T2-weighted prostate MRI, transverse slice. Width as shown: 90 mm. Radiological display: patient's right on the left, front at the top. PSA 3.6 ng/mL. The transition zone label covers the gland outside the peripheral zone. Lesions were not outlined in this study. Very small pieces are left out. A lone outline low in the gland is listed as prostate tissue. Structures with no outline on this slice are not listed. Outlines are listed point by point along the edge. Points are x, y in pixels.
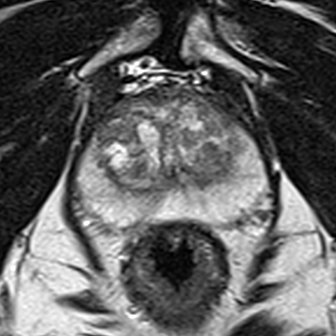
Findings: Position of the peripheral zone (PZ): outline 223,113 247,123 262,147 262,195 252,214 233,224 166,224 144,231 112,231 92,220 78,193 78,171 101,131 101,158 114,179 153,189 187,189 225,171 232,132. Transition zone: outline 160,89 196,92 224,112 234,155 221,178 152,191 108,176 99,159 108,113 127,97. The gland measures 49 mm transverse by 38 mm anteroposterior on this slice. The transition zone makes up about 50% of the gland's cross-section. The peripheral zone is hyperintense to the transition zone.